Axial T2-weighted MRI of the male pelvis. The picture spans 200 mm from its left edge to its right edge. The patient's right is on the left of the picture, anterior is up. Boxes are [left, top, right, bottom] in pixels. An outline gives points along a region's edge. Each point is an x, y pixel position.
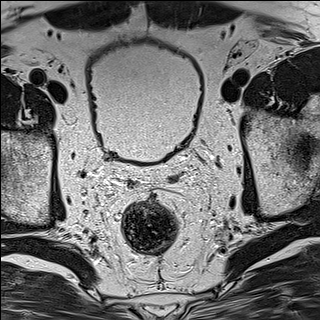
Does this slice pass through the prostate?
No. The slice lies above the base of the gland.